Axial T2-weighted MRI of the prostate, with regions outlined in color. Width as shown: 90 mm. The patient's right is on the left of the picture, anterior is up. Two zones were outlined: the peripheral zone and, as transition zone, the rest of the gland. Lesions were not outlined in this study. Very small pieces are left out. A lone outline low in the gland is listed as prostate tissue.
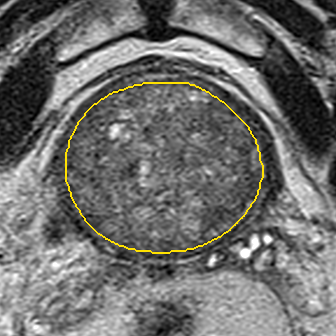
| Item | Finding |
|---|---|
| Yellow | transition zone (TZ) |